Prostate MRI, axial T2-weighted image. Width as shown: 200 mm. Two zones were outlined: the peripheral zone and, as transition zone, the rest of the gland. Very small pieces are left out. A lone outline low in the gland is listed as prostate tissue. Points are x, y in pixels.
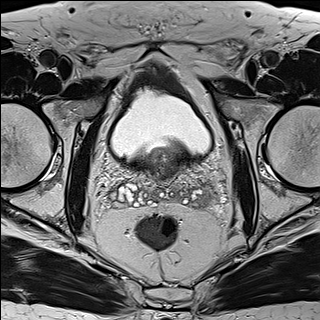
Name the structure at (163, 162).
The transition zone (TZ).
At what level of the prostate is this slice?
Base.